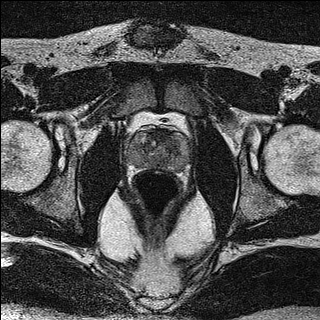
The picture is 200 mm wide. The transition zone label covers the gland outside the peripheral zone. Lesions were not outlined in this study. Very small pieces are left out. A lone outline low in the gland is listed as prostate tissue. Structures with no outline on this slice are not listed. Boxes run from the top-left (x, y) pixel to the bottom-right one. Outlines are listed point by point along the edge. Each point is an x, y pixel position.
- Prostate MRI, axial T2-weighted image.
- The slice passes through the prostate at the mid-gland.
- The peripheral zone (PZ) is at outline 141,131 149,131 139,147 139,154 143,159 155,163 167,162 173,159 178,152 178,145 171,139 172,132 181,132 190,144 190,162 188,165 181,170 174,170 170,166 152,165 150,167 138,167 134,165 129,156 130,144 135,135.
- Transition zone: box (139, 130) to (178, 163).
- The gland measures 38 mm transverse by 25 mm anteroposterior on this slice.
- The transition zone makes up about 50% of the gland's cross-section.
- The peripheral zone has higher T2 signal than the transition zone.